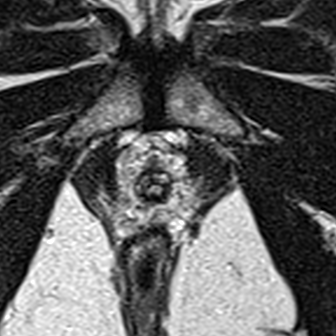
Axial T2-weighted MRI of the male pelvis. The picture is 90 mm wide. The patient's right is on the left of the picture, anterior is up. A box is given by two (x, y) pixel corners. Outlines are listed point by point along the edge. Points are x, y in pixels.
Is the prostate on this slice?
The prostate is not on this slice. The slice is inferior to the prostate apex.